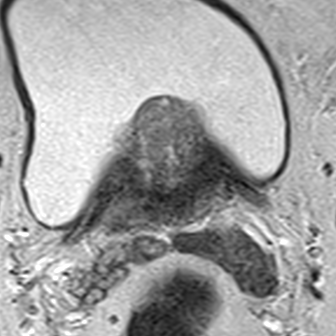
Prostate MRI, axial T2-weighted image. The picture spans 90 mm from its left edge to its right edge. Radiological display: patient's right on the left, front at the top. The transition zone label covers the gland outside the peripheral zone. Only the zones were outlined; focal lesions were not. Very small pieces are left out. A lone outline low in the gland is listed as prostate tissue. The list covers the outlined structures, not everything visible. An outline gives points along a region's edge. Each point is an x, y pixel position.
- This slice is at the base.
- Position of the transition zone (TZ): outline (156, 97) (181, 101) (206, 136) (199, 169) (174, 192) (147, 187) (129, 149) (141, 108).